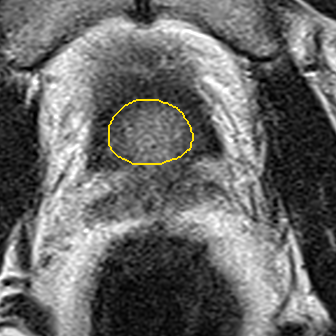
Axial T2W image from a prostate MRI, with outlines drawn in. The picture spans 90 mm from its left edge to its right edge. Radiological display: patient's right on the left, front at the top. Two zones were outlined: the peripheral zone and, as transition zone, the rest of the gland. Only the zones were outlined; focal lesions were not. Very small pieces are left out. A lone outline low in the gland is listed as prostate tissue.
- Outlined in yellow: the transition zone.
This slice is at the base.